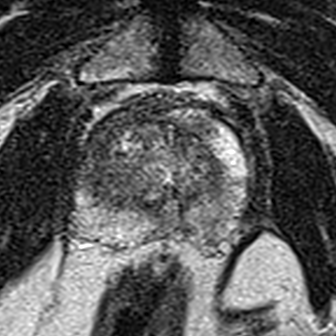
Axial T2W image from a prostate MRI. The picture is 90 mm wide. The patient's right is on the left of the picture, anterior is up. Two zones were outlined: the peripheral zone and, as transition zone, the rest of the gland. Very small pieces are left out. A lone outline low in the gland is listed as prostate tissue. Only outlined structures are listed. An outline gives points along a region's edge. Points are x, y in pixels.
{"peripheral zone": "outline 163,104 193,104 234,121 248,152 246,214 210,246 172,235 156,235 123,249 101,246 82,232 73,215 73,194 88,147 99,171 101,193 129,207 188,205 202,200 215,180 213,157 197,139 162,118", "transition zone": "outline 134,107 159,107 208,149 215,181 203,200 139,209 101,194 89,141 101,123", "peripheral zone signal": "hyperintense to the transition zone"}